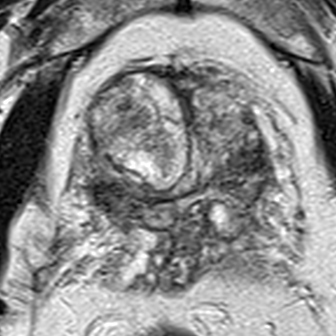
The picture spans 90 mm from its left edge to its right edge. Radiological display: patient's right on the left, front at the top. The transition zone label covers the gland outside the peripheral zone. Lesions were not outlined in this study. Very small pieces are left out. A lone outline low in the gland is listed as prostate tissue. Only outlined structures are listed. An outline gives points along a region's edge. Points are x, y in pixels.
{"study": "Axial T2W image from a prostate MRI", "transition zone": "outline (155, 67) (211, 70) (237, 89) (254, 121) (254, 145) (237, 174) (201, 193) (156, 200) (105, 171) (91, 145) (91, 106) (118, 77)"}